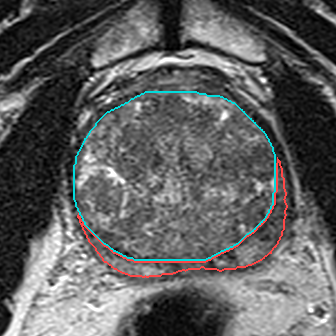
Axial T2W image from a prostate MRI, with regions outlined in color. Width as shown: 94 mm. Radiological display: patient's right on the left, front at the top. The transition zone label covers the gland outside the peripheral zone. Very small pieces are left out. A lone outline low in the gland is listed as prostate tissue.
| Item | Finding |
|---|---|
| Red | peripheral zone (PZ) |
| Cyan | transition zone |
The slice passes through the prostate at the mid-gland. The gland measures 60 mm transverse by 53 mm anteroposterior on this slice. The transition zone makes up about 85% of the gland's cross-section.